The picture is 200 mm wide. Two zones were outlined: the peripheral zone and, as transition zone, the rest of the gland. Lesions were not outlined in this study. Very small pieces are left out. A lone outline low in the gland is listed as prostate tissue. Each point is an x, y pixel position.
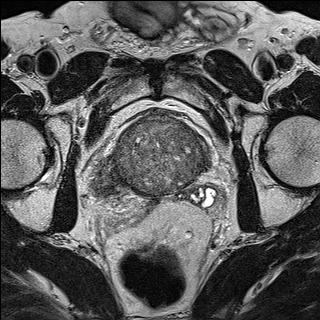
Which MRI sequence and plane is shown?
Axial T2W image from a prostate MRI.
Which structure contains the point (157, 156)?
The transition zone.